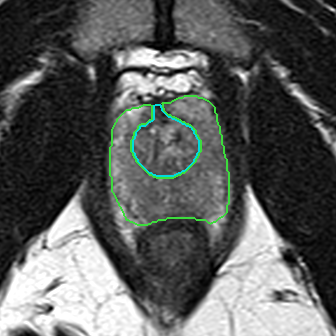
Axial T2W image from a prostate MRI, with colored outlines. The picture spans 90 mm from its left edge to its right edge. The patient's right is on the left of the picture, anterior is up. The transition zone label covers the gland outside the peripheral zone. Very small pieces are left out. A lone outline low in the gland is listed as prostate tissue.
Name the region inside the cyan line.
The transition zone.
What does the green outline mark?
The peripheral zone (PZ).
The gland measures 33 mm transverse by 35 mm anteroposterior on this slice. The transition zone makes up about 25% of the gland's cross-section.